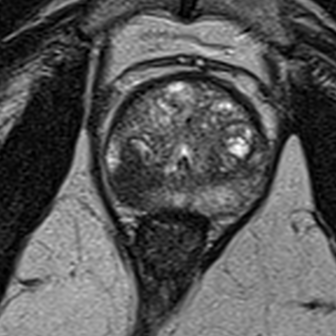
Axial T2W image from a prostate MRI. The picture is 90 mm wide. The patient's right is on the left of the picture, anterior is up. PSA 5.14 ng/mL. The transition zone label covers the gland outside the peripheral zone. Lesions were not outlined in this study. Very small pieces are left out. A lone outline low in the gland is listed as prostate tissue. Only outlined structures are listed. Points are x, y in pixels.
Level: mid-gland. The peripheral zone (PZ) is at (216, 196). Position of the transition zone: (192, 130). On this slice the prostate is 43 mm wide and 36 mm front to back.